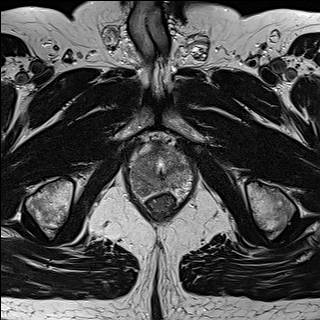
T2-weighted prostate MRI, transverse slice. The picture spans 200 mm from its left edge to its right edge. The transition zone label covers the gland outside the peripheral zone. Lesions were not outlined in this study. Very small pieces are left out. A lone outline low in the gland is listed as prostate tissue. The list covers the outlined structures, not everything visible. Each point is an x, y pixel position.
- Level: apex.
- Position of the peripheral zone: (143, 187).
- The transition zone is at (156, 166).
- About 55% of the gland's area here is transition zone.